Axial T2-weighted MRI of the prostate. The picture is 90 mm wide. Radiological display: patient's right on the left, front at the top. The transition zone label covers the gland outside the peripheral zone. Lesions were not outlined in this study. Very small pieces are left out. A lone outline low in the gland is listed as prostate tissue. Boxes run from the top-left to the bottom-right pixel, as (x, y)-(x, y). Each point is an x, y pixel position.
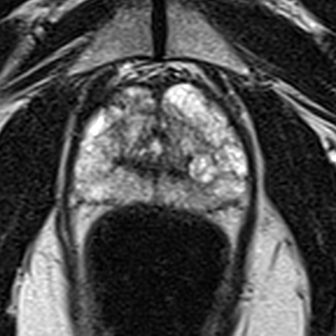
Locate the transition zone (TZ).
Box (112, 112)-(203, 180).
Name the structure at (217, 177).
The peripheral zone.